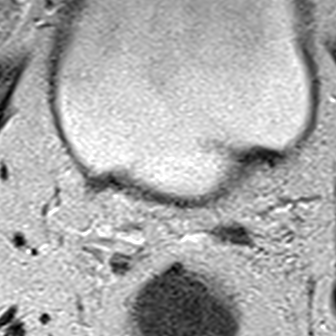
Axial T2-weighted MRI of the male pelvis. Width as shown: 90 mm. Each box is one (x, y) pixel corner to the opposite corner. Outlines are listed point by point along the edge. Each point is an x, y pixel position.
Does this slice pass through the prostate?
This slice does not pass through the prostate. The slice lies above the base of the gland.